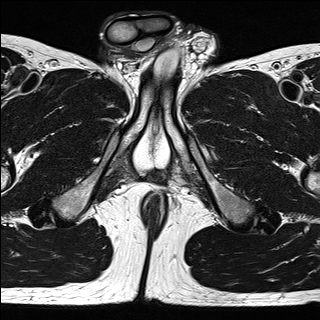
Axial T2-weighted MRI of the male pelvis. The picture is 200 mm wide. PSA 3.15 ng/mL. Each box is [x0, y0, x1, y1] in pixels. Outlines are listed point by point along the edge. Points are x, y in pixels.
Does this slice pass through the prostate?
No. The slice lies below the apex of the gland.